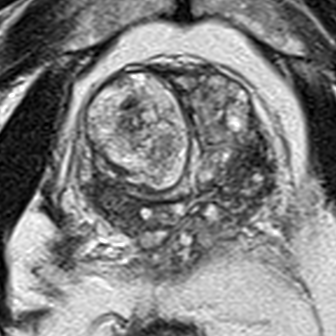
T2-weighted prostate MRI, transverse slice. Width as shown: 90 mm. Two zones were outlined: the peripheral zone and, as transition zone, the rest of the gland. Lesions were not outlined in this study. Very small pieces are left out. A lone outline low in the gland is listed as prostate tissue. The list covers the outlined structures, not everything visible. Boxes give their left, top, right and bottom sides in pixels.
- Position of the transition zone: box left=85, top=66, right=258, bottom=204.